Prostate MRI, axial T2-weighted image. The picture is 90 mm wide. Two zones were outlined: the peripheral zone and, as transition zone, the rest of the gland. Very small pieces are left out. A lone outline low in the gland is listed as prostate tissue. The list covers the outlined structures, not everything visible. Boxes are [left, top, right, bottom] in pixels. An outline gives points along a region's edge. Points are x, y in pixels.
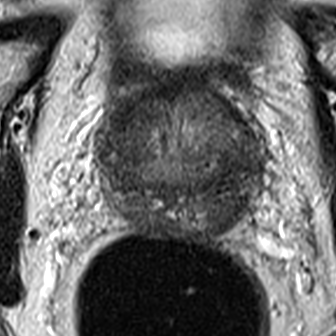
- The peripheral zone (PZ) is at outline 243,127 254,141 254,175 245,207 224,231 202,239 161,236 145,229 114,198 105,173 107,144 132,180 165,192 194,194 235,163.
- Position of the transition zone (TZ): box [108, 89, 242, 194].
- The gland measures 40 mm transverse by 40 mm anteroposterior on this slice.